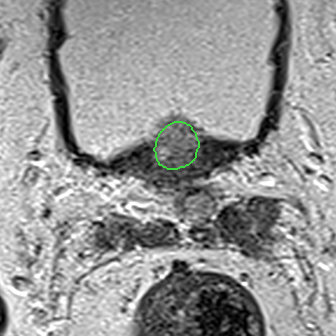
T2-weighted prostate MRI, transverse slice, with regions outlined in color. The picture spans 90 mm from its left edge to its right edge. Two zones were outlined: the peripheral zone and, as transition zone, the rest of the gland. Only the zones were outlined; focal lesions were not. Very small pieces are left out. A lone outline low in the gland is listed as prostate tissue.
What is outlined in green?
The transition zone (TZ).